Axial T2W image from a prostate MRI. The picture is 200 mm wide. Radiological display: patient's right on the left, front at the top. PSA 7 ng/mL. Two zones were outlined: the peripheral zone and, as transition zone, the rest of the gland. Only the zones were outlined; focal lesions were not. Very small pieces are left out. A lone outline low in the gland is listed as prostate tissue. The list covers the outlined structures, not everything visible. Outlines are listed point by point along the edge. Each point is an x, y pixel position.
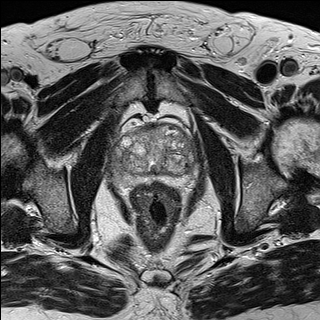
Peripheral zone (PZ): outline (110, 151) (114, 158) (121, 166) (141, 176) (162, 174) (169, 176) (179, 176) (188, 172) (195, 165) (199, 158) (199, 165) (193, 179) (181, 186) (168, 186) (155, 181) (151, 181) (141, 185) (129, 185) (119, 181) (113, 176) (109, 168). Position of the transition zone (TZ): outline (151, 125) (174, 127) (192, 140) (198, 160) (189, 172) (180, 176) (140, 176) (117, 163) (111, 152) (114, 143) (136, 128). On this slice the prostate is 56 mm wide and 38 mm front to back. About 80% of the gland's area here is transition zone.